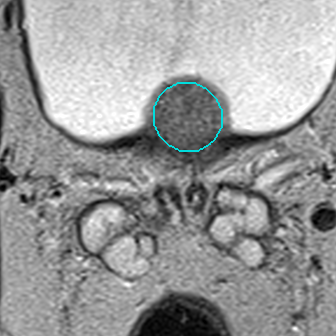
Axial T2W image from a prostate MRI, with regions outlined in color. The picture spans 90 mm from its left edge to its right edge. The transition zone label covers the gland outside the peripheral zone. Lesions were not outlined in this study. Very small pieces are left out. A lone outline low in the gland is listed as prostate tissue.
Outlined in cyan: the transition zone.
This slice is at the base.